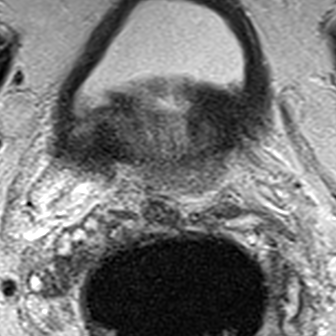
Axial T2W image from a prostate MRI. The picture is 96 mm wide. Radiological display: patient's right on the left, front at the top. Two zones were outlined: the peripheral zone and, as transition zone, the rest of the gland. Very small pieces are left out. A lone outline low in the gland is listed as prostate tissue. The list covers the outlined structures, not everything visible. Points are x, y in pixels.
Findings: This slice is at the base. The transition zone is at (179, 144).